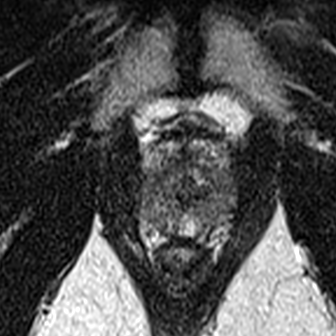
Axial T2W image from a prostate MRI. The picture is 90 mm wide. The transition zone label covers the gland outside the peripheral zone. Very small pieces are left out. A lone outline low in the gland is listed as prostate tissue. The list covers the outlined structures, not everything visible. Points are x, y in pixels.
Findings: This slice is at the apex. The peripheral zone (PZ) is at (159, 206). Transition zone: (188, 188). The gland measures 25 mm transverse by 22 mm anteroposterior on this slice. The transition zone makes up about 15% of the gland's cross-section.